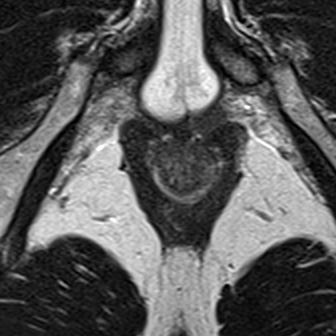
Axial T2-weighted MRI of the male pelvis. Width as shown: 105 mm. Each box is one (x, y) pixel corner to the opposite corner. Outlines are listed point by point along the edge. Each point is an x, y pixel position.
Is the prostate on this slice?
The prostate is not on this slice. The slice lies below the apex of the gland.